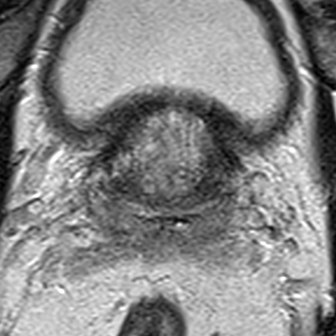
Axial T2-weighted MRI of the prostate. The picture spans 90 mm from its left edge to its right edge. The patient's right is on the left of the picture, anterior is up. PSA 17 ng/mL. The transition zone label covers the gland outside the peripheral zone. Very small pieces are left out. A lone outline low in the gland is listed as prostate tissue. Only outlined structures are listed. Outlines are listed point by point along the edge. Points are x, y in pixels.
This slice is at the base. Peripheral zone: outline 233,154 238,200 226,228 209,240 174,242 129,235 105,223 91,203 89,180 101,161 137,200 172,207 197,205 219,183. Position of the transition zone (TZ): outline 162,104 195,109 231,149 229,169 198,205 136,200 102,164 143,112. About 60% of the gland's area here is transition zone.